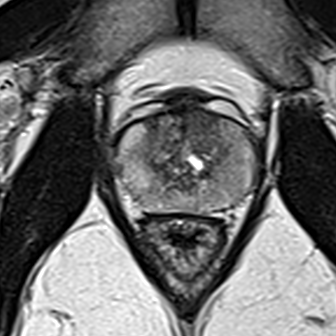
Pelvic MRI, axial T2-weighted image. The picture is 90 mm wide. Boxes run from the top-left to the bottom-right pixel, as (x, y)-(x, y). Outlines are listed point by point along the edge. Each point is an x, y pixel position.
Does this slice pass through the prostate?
Yes.
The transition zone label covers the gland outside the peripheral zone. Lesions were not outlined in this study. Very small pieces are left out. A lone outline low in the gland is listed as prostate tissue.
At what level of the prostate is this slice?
Mid-gland.
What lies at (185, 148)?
The transition zone.
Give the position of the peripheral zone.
Outline (137, 122) (146, 124) (149, 131) (152, 167) (176, 187) (195, 187) (207, 181) (224, 153) (224, 126) (241, 128) (256, 154) (251, 187) (240, 198) (212, 208) (161, 205) (138, 196) (124, 180) (116, 159) (123, 132).